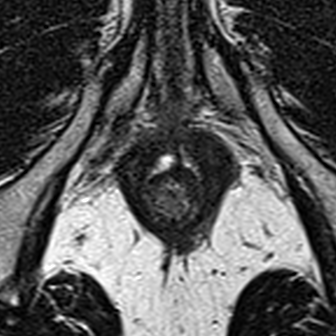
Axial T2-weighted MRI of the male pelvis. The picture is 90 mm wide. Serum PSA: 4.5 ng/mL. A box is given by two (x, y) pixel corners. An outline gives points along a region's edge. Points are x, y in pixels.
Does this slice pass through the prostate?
This slice does not pass through the prostate. The slice lies below the apex of the gland.